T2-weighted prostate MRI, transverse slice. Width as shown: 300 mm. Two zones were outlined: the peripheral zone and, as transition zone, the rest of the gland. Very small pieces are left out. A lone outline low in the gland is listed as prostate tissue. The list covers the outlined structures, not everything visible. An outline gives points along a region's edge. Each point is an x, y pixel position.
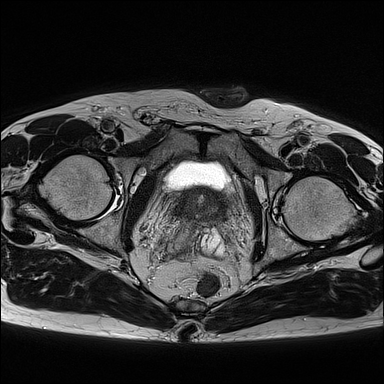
- The slice passes through the prostate at the base.
- Position of the transition zone: outline 196,191 206,191 218,201 214,214 205,221 194,219 184,209 187,198.